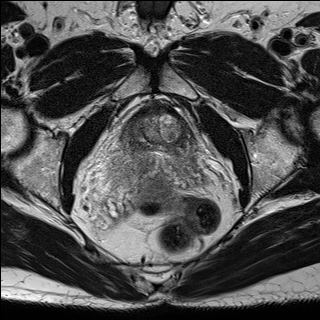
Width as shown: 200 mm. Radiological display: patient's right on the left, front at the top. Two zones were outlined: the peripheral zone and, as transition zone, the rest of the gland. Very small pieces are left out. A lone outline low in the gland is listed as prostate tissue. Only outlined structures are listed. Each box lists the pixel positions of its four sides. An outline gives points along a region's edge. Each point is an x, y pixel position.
Prostate MRI, axial T2-weighted image. Position of the peripheral zone: outline (174, 113) (186, 124) (190, 131) (191, 144) (186, 151) (156, 152) (147, 150) (132, 150) (125, 147) (122, 140) (123, 129) (126, 124) (135, 116) (141, 118) (143, 135) (148, 141) (156, 144) (170, 144) (176, 142) (182, 134) (183, 125). Transition zone (TZ): box left=134, top=104, right=183, bottom=144. About 55% of the gland's area here is transition zone.